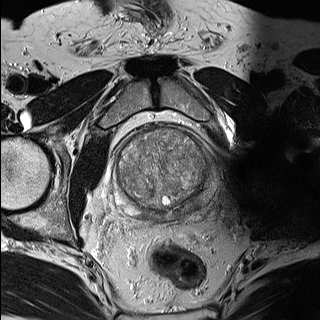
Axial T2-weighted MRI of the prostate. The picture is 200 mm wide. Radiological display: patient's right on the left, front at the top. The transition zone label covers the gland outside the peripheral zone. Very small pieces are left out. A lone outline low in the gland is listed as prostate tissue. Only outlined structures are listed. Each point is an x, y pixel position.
Findings: Level: mid-gland. The peripheral zone is at (191, 204). Position of the transition zone (TZ): (160, 168). The gland measures 66 mm transverse by 59 mm anteroposterior on this slice.